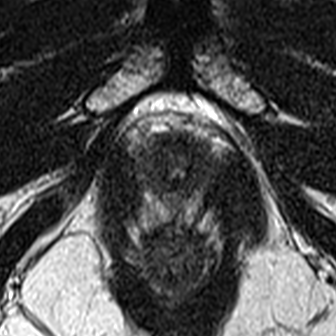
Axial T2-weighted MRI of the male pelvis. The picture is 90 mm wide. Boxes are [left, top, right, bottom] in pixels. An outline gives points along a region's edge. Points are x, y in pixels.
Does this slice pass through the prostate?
No. The slice lies below the apex of the gland.